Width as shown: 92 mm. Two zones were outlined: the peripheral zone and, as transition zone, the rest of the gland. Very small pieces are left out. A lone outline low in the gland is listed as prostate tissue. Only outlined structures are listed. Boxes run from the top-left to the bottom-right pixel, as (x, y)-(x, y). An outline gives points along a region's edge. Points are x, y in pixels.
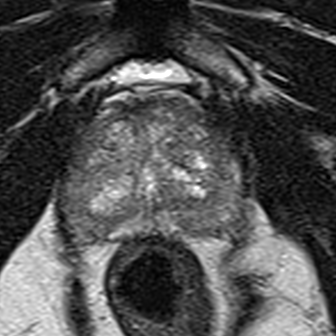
Axial T2-weighted MRI of the prostate. Level: apex. The peripheral zone (PZ) is at outline (228, 151) (237, 166) (239, 199) (234, 211) (218, 225) (199, 230) (142, 230) (129, 235) (102, 235) (87, 228) (72, 211) (71, 205) (76, 205) (92, 214) (125, 214) (145, 203) (181, 203) (194, 209) (210, 209) (225, 194). Position of the transition zone (TZ): box (65, 100)-(227, 214). On this slice the prostate is 48 mm wide and 37 mm front to back.